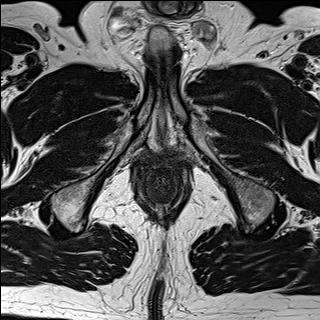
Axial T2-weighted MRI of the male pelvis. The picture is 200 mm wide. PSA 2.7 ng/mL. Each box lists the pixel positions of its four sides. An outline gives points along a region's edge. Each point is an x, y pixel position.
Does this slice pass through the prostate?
No. The slice is inferior to the prostate apex.